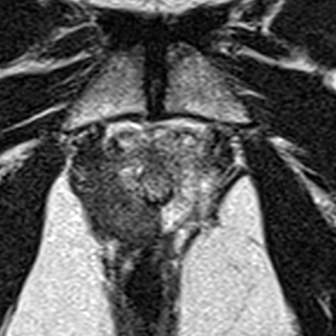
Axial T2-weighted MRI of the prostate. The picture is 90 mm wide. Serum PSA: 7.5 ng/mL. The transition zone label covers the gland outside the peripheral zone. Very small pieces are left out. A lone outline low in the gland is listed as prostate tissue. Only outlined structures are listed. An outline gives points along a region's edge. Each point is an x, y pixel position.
Level: apex. Position of the peripheral zone: outline 136,145 171,145 195,169 188,221 160,238 121,231 98,204 105,164, leaving out outline 153,162 159,162 173,179 173,194 164,206 151,206 138,192 143,172. Position of the transition zone: outline 153,162 159,162 173,179 173,194 164,206 151,206 138,192 143,172.